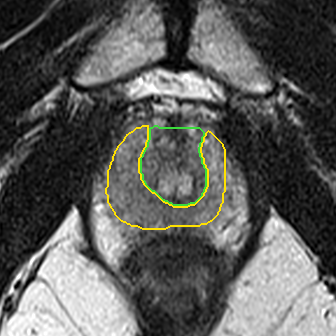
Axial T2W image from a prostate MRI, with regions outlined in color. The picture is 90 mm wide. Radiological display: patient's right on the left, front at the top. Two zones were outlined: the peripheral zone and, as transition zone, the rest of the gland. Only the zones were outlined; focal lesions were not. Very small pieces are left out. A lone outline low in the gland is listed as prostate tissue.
- Yellow: the peripheral zone.
- Green: the transition zone (TZ).
The slice passes through the prostate at the apex. The gland measures 33 mm transverse by 28 mm anteroposterior on this slice. The transition zone makes up about 40% of the gland's cross-section.